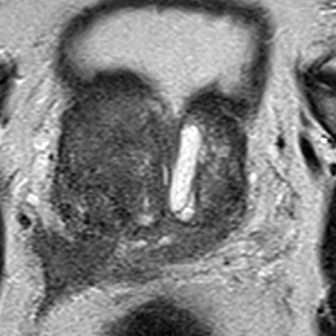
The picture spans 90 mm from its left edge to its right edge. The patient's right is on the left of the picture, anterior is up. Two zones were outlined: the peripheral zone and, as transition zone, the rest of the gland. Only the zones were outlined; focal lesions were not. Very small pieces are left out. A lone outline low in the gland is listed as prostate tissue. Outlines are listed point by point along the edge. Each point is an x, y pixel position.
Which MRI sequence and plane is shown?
Prostate MRI, axial T2-weighted image.
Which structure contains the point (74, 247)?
The peripheral zone (PZ).
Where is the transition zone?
Outline 114,86 213,107 235,127 242,194 223,230 144,244 111,237 77,213 61,168 63,132 87,98.